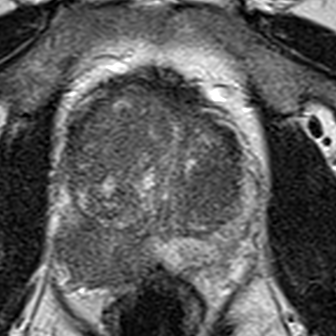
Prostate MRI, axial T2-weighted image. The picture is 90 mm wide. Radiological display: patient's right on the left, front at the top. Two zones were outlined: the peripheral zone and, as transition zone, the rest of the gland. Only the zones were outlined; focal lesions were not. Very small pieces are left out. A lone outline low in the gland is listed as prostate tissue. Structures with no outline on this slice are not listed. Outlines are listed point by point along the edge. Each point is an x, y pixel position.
Findings: The slice passes through the prostate at the mid-gland. Position of the peripheral zone (PZ): outline (242, 157) (253, 172) (255, 213) (237, 244) (213, 262) (125, 281) (92, 281) (62, 261) (55, 223) (67, 185) (93, 215) (117, 229) (193, 234) (218, 225) (232, 211) (241, 191). Transition zone: outline (137, 71) (177, 76) (234, 129) (243, 192) (220, 227) (194, 236) (125, 234) (74, 197) (71, 114) (99, 85).